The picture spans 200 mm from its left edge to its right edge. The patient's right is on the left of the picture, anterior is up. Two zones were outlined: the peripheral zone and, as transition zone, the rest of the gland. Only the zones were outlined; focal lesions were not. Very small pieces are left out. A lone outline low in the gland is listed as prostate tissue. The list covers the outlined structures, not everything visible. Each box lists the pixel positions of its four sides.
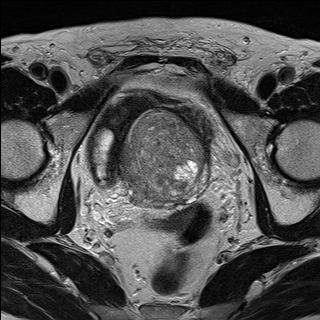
Prostate MRI, axial T2-weighted image. Transition zone: box left=120, top=109, right=211, bottom=207.